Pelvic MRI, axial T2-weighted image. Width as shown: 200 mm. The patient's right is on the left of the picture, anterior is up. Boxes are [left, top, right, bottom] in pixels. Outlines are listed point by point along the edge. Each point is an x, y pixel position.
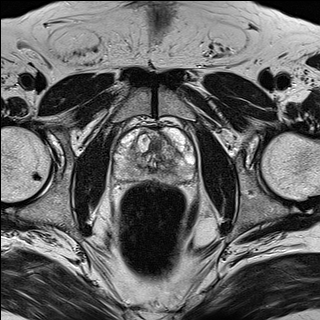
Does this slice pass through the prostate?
Yes.
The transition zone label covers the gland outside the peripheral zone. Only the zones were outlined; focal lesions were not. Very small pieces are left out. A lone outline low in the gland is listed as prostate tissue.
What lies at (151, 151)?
The transition zone.
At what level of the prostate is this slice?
Mid-gland.
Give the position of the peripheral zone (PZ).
(181, 172).